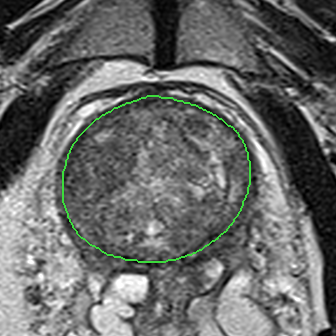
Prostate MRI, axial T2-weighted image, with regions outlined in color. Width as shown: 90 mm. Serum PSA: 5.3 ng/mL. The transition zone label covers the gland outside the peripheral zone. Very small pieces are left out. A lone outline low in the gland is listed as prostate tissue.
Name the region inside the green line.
The transition zone.